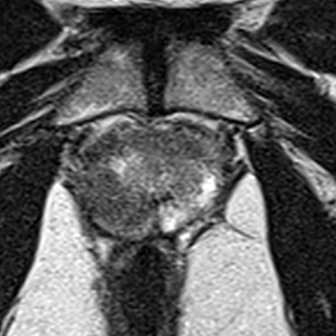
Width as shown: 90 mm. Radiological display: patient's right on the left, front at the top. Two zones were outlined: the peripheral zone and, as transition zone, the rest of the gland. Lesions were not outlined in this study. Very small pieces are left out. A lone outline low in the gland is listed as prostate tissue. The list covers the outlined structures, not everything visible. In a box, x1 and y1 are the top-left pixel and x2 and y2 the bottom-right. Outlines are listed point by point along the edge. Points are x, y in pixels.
{"study": "Axial T2W image from a prostate MRI", "level": "apex", "peripheral zone (PZ)": "outline 116,140 125,177 151,195 175,195 200,183 217,165 218,184 206,208 173,232 146,237 118,234 97,223 85,206 85,176 92,158", "transition zone": "box x1=115 y1=132 x2=215 y2=197", "transition zone share": "about 45% of the gland's area"}